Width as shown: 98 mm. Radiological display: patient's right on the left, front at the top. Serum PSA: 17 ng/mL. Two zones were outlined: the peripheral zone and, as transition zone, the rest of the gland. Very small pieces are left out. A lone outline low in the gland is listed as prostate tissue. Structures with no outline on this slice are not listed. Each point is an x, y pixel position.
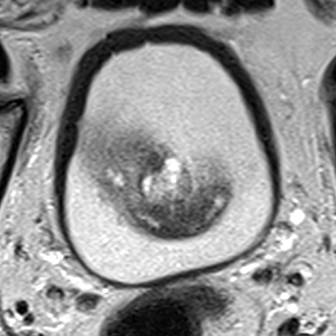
{"study": "Prostate MRI, axial T2-weighted image", "level": "base", "transition zone": "(168, 194)"}